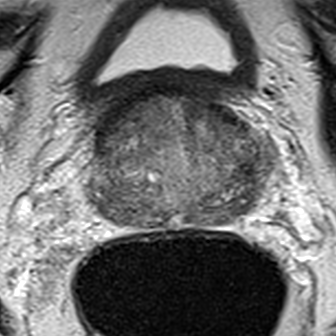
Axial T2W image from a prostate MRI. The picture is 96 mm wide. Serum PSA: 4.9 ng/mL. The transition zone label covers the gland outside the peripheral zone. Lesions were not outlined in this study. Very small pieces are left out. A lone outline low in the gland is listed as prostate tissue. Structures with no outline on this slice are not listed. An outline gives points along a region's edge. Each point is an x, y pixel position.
{"peripheral zone": "outline (241, 119) (251, 121) (266, 136) (271, 146) (271, 175) (262, 197) (229, 224) (135, 226) (116, 222) (95, 203) (82, 177) (82, 146) (93, 132) (106, 126) (102, 138) (106, 162) (130, 193) (156, 204) (199, 204) (227, 198) (245, 187) (260, 165) (260, 147)", "transition zone (TZ)": "outline (158, 90) (234, 111) (262, 146) (254, 181) (200, 206) (155, 206) (125, 192) (104, 163) (102, 130) (125, 105)", "transition zone share": "about 70% of the gland's area"}